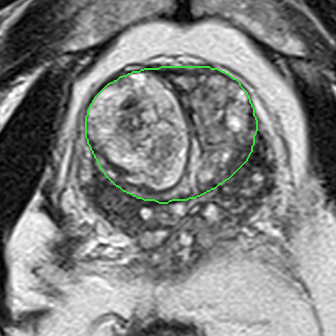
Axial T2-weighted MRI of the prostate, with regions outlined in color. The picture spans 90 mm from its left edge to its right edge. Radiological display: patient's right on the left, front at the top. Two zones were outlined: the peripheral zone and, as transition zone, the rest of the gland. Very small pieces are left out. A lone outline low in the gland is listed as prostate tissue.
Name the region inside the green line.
The transition zone.